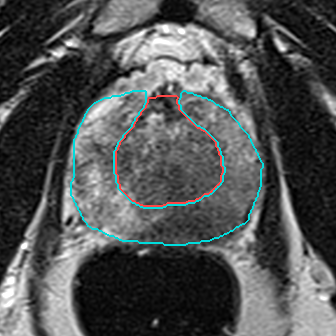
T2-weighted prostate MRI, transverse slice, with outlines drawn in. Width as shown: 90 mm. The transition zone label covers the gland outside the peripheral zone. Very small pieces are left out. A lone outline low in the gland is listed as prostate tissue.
{"cyan": "peripheral zone", "red": "transition zone"}